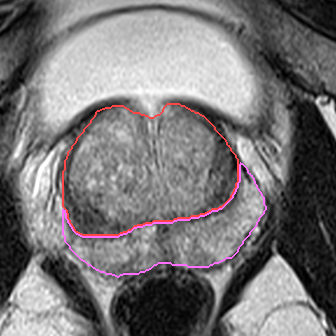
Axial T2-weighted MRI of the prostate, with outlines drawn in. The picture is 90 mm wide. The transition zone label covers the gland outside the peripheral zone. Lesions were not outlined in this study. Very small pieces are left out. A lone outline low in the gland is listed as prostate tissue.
{"magenta": "peripheral zone (PZ)", "red": "transition zone"}